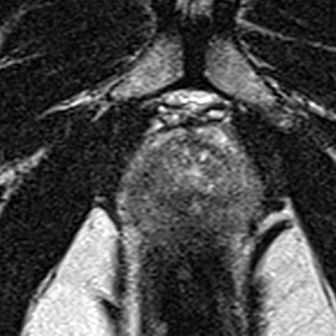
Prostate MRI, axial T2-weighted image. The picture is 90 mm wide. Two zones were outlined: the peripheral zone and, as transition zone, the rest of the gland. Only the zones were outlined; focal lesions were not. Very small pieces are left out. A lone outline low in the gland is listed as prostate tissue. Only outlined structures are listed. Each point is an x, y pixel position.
- Position of the peripheral zone: (236, 212).
- The transition zone (TZ) is at (187, 177).
- On this slice the prostate is 37 mm wide and 32 mm front to back.
- About 40% of the gland's area here is transition zone.